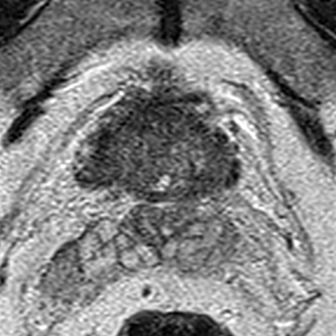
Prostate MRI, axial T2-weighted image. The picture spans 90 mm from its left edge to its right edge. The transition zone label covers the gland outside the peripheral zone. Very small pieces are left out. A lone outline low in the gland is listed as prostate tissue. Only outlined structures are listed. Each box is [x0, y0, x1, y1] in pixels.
Findings: The slice passes through the prostate at the base. Position of the transition zone: box [75, 97, 239, 198].